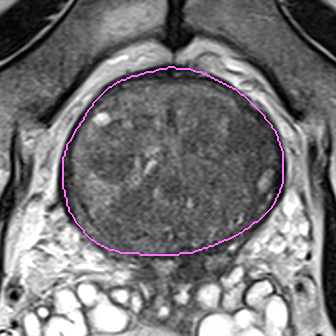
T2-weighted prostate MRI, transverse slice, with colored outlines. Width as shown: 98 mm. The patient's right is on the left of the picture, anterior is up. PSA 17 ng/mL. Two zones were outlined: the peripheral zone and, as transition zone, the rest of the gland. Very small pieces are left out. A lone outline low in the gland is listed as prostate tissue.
Magenta: the transition zone (TZ).